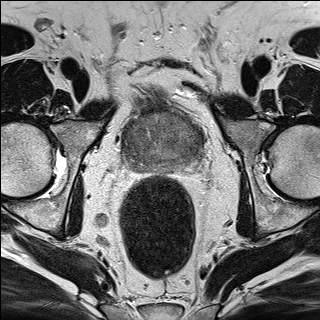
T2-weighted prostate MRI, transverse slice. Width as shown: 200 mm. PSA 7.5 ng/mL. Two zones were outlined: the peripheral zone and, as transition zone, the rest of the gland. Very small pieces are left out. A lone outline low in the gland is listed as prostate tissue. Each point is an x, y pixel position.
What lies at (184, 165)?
The peripheral zone (PZ).
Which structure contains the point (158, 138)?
The transition zone (TZ).